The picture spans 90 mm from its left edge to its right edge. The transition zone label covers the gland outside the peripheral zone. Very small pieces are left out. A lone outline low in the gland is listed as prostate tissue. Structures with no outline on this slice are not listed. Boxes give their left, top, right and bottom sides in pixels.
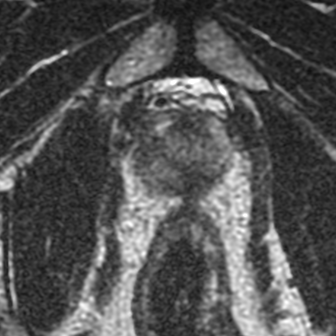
Prostate MRI, axial T2-weighted image. Outlined prostate tissue: box left=138, top=114, right=227, bottom=190.